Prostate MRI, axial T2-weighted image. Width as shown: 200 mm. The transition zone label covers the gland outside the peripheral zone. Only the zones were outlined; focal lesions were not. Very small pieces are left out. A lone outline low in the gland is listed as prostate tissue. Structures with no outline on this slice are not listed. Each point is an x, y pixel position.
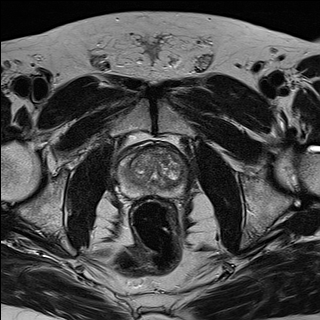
{"peripheral zone": "(131, 189)", "transition zone (TZ)": "(155, 164)", "transition zone share": "about 55% of the gland's area"}